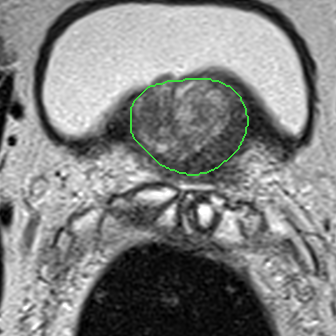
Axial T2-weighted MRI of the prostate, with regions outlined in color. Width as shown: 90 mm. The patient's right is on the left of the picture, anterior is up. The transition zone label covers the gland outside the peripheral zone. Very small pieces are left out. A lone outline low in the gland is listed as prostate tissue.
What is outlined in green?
The transition zone.